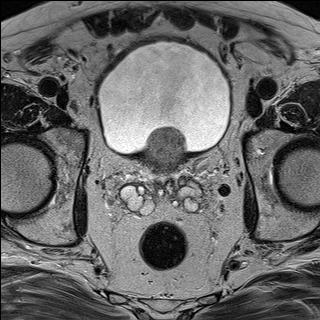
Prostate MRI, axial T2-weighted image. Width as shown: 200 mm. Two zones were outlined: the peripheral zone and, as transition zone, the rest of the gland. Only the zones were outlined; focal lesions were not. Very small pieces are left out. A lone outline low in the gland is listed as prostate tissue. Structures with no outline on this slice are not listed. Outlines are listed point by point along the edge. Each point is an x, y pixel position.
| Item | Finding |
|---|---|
| Level | base |
| Transition zone (TZ) | outline (159, 129) (174, 129) (184, 139) (184, 155) (173, 166) (158, 166) (148, 156) (147, 142) |